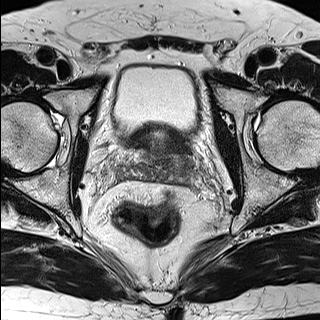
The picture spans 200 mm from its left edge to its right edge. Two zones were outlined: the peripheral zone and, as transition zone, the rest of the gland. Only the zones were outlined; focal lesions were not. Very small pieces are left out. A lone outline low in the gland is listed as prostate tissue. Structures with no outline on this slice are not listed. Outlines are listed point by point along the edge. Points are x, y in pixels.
- Axial T2-weighted MRI of the prostate.
- Level: base.
- Transition zone (TZ): outline (151, 123) (174, 128) (182, 139) (181, 148) (163, 154) (145, 148) (139, 135).